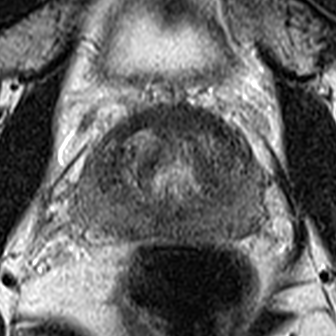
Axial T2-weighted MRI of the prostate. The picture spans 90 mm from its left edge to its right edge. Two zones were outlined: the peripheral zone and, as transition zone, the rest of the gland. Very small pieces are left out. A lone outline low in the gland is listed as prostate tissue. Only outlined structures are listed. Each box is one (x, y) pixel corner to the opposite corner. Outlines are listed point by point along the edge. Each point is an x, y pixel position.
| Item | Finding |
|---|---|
| Level | mid-gland |
| Peripheral zone (PZ) | outline 109,137 117,175 144,211 175,218 231,197 254,161 263,181 259,219 244,232 214,239 138,239 99,225 86,210 81,189 89,162 |
| Transition zone | box (110, 106) to (249, 218) |
| Gland size | 49 x 36 mm (transverse x anteroposterior) |